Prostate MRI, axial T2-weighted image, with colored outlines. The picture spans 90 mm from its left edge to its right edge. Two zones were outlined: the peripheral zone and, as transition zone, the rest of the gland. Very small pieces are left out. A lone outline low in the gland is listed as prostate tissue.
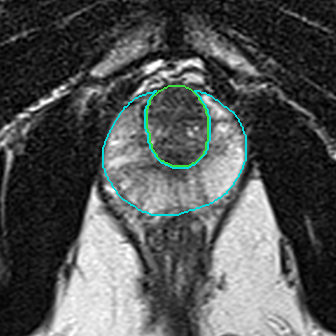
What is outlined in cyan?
The peripheral zone (PZ).
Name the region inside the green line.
The transition zone.
On this slice the prostate is 39 mm wide and 35 mm front to back. About 30% of the gland's area here is transition zone. The peripheral zone has higher T2 signal than the transition zone.